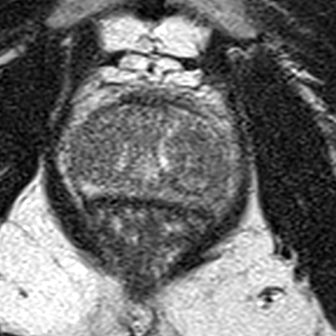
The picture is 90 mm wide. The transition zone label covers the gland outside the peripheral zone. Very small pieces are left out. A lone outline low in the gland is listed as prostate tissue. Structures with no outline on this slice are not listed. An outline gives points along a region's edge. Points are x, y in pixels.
{"study": "Axial T2-weighted MRI of the prostate", "peripheral zone": "outline 115,82 177,89 217,109 242,156 237,197 219,210 183,212 155,198 107,203 76,188 60,156 65,123 85,97, except outline 130,101 174,106 203,120 223,160 214,188 186,195 159,185 96,185 82,177 74,154 85,127 101,111", "transition zone (TZ)": "outline 130,101 174,106 203,120 223,160 214,188 186,195 159,185 96,185 82,177 74,154 85,127 101,111", "transition zone share": "about 60% of the gland's area"}